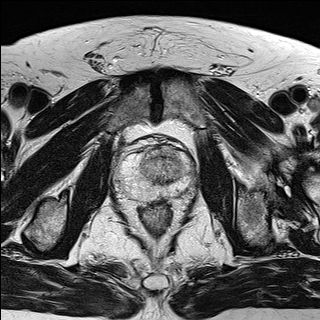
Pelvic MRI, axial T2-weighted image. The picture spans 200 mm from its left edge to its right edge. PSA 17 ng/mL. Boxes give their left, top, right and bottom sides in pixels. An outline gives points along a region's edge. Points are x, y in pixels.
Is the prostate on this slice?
Yes.
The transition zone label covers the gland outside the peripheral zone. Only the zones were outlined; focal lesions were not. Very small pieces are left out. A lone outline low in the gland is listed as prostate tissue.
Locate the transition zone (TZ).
Outline (167, 147) (176, 150) (177, 156) (185, 166) (185, 174) (174, 182) (152, 181) (142, 173) (141, 164) (144, 158) (141, 153) (138, 153).
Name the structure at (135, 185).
The peripheral zone.